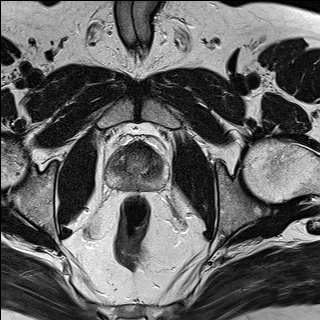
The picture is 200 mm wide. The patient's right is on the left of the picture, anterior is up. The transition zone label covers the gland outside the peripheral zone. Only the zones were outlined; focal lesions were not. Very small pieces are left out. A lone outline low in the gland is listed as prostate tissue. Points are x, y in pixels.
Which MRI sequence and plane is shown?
Axial T2-weighted MRI of the prostate.
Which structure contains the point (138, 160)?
The transition zone.
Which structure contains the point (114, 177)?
The peripheral zone (PZ).
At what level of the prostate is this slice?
Mid-gland.